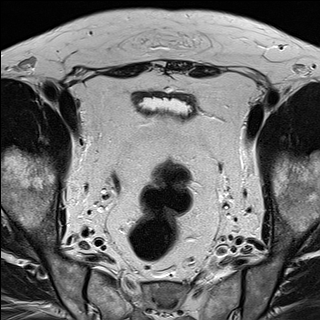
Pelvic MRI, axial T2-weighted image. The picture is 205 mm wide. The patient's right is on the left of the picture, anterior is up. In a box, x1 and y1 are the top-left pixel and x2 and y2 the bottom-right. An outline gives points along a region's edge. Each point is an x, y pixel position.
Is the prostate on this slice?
No. The slice is superior to the prostate base.